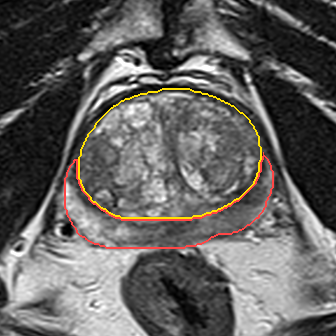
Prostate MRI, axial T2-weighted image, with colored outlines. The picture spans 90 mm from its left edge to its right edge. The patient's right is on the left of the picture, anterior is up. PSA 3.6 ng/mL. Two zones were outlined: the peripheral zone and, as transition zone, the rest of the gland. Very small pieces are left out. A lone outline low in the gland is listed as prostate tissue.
The red line outlines the peripheral zone. The yellow line outlines the transition zone (TZ).
The slice passes through the prostate at the mid-gland. About 70% of the gland's area here is transition zone.